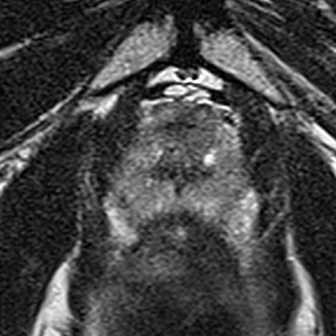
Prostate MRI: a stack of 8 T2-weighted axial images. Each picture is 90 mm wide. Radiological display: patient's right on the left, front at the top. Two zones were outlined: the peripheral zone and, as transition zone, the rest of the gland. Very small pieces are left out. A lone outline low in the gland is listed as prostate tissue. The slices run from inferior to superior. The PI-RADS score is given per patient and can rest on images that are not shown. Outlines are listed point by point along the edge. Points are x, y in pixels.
Picture 1, apex. Position of the outlined prostate tissue: outline 180,121 209,124 233,144 235,197 208,217 139,214 119,196 119,163 144,133.
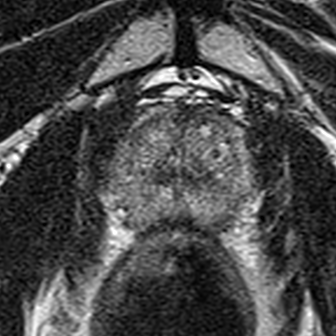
Picture 2, apex. Position of the transition zone: outline 183,110 217,112 235,124 239,171 194,199 133,188 123,137 146,117.
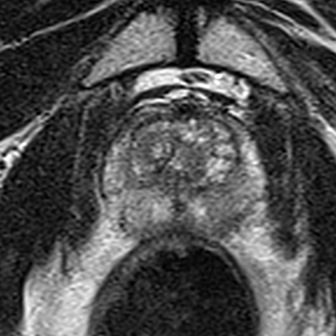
Picture 3, mid-gland. The transition zone is at outline 173,107 215,107 238,135 238,170 199,198 156,198 126,175 122,134 139,117.
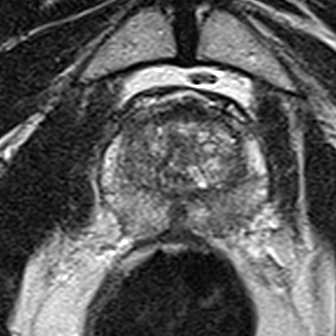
Picture 4, mid-gland. Transition zone: outline 167,103 231,111 251,166 226,198 170,203 127,182 122,136 141,110.
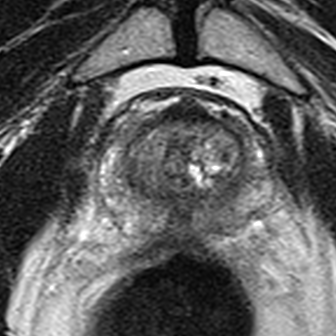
Picture 5, mid-gland. The transition zone is at outline 167,110 216,117 240,132 250,161 227,200 156,207 137,196 122,173 126,142.
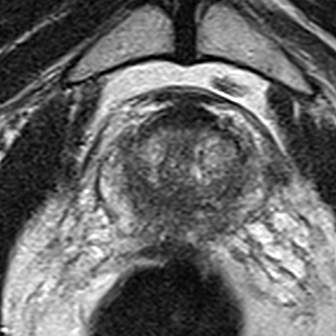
Picture 6, mid-gland. The transition zone is at outline 163,112 212,114 240,139 245,170 220,207 158,210 134,196 124,137.
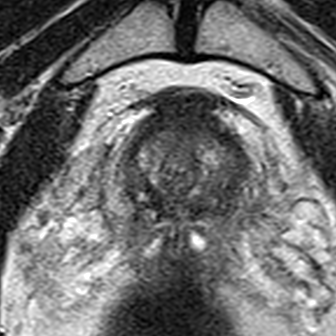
Picture 7, base. Position of the transition zone: outline 173,99 223,111 248,153 239,199 194,225 152,217 121,180 128,128.
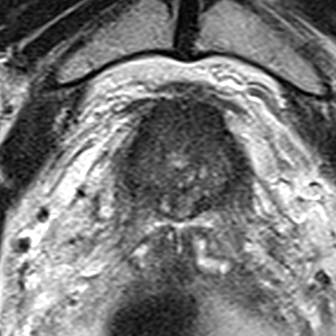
Picture 8, base. Position of the transition zone: outline 172,104 216,114 239,158 228,193 190,215 159,210 132,165 143,119.
Summary: At its widest the gland measures about 44 mm transverse by 36 mm anteroposterior. Assessment category: PI-RADS 3 (equivocal for clinically significant cancer).